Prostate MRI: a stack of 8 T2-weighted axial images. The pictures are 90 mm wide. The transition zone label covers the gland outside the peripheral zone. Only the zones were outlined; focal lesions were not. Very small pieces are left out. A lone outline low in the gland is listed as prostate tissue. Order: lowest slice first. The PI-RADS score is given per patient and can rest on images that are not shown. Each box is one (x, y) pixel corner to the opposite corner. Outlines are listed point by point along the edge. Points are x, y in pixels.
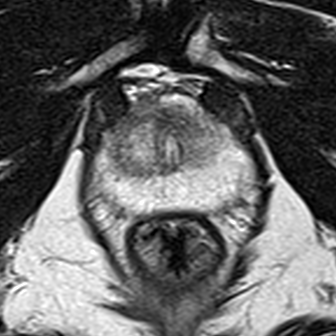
Picture 1, apex. Peripheral zone (PZ): outline 164,95 194,100 233,130 244,146 244,180 234,197 216,210 204,214 132,212 118,202 101,175 99,155 115,131 120,131 122,156 141,168 173,168 197,154 202,138 191,117 174,107 145,106.
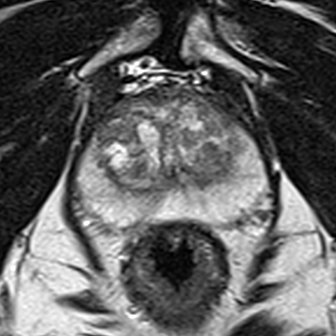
Picture 2, apex. Position of the peripheral zone (PZ): outline 223,113 247,123 262,147 262,195 252,214 233,224 166,224 144,231 112,231 92,220 78,193 78,171 101,131 101,158 114,179 153,189 187,189 225,171 232,132.
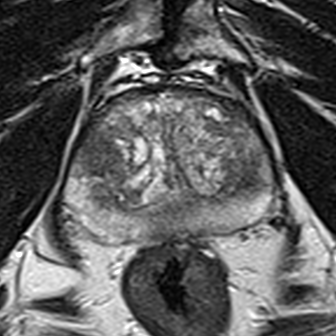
Picture 3, mid-gland. Position of the peripheral zone (PZ): outline 252,133 262,142 272,167 274,197 265,215 251,224 157,242 104,242 79,228 71,216 69,177 84,145 83,159 92,182 117,205 183,210 228,198 246,185 255,164.
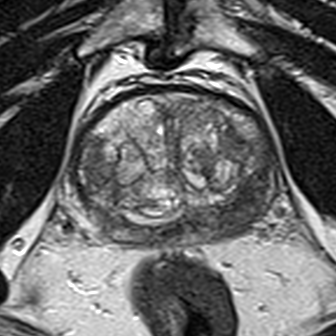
Picture 4, mid-gland. Position of the peripheral zone (PZ): outline 265,143 276,161 276,184 251,227 235,238 193,252 111,247 80,227 66,198 66,179 77,160 78,178 85,192 107,214 137,224 198,221 229,209 255,187 265,162.
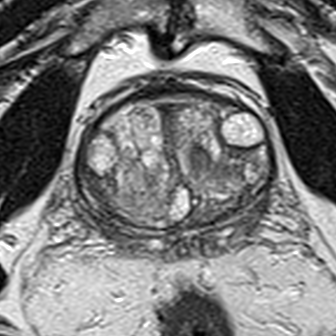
Picture 5. Position of the transition zone (TZ): box (78, 91) to (269, 233).
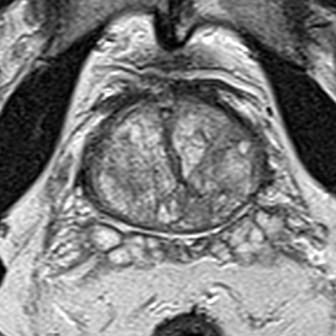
Picture 6. Transition zone (TZ): box (85, 93) to (262, 231).
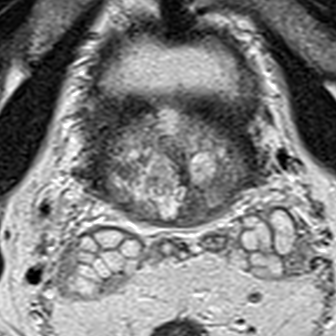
Picture 7, base. The transition zone (TZ) is at box (104, 103) to (243, 219).
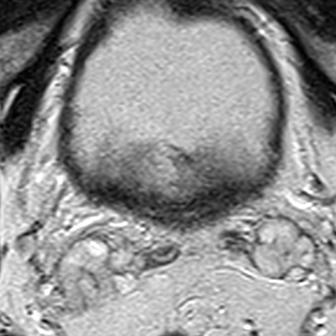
Picture 8, base. Transition zone (TZ): box (143, 149) to (192, 197).
Largest cross-section: about 56 x 43 mm (transverse x anteroposterior). The transition zone accounts for about 75% of the outlined gland volume. About 25% of the outlined gland is peripheral zone. PI-RADS category: 2, clinically significant cancer unlikely.